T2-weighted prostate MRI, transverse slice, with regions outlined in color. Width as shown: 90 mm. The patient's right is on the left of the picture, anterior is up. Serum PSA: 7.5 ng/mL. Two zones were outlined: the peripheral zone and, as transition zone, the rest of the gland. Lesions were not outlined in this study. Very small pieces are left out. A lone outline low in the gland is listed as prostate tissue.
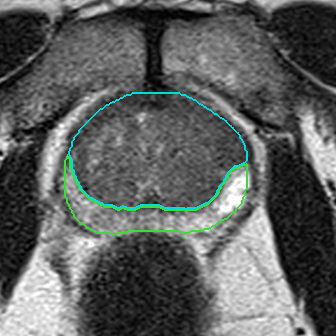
{"green": "peripheral zone (PZ)", "cyan": "transition zone (TZ)"}